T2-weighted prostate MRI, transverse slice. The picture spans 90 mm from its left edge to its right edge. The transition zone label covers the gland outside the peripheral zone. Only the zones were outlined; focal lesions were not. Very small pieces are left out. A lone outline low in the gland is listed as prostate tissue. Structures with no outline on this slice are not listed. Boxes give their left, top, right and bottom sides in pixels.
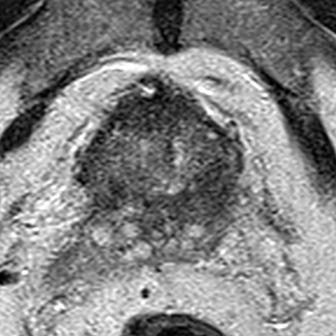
- The slice passes through the prostate at the base.
- The transition zone (TZ) is at box left=87, top=102, right=236, bottom=211.